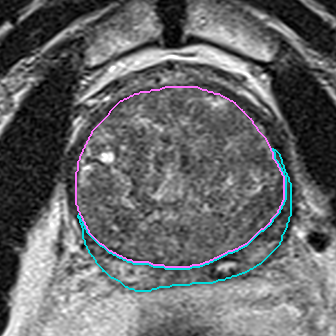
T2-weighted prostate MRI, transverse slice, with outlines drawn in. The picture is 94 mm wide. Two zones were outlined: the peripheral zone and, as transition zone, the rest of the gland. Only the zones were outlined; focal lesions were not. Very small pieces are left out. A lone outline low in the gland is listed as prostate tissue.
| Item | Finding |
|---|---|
| Cyan | peripheral zone (PZ) |
| Magenta | transition zone |
The slice passes through the prostate at the mid-gland. The gland measures 61 mm transverse by 58 mm anteroposterior on this slice.